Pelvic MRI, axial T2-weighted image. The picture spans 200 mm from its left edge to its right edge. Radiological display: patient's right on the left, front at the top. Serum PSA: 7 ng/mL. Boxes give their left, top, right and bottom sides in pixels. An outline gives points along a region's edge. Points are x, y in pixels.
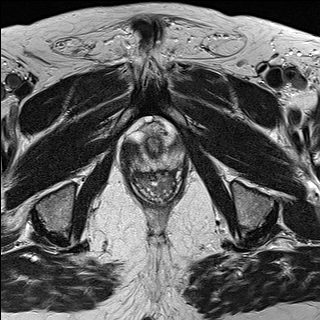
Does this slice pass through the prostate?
No. The slice lies below the apex of the gland.